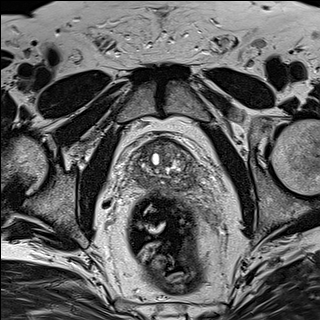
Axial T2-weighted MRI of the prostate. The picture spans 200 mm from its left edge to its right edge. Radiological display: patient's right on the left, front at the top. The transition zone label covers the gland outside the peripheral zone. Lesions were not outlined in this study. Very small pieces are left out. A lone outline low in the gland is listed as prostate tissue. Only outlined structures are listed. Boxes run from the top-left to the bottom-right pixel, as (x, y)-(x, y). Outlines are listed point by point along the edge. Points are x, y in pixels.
The peripheral zone (PZ) is at outline (138, 153) (137, 156) (138, 167) (148, 175) (165, 181) (176, 179) (186, 173) (191, 167) (193, 159) (197, 170) (196, 179) (190, 186) (183, 188) (176, 188) (165, 185) (160, 186) (144, 185) (134, 176) (130, 168) (131, 161). The transition zone is at box (137, 142)-(193, 181). About 70% of the gland's area here is transition zone.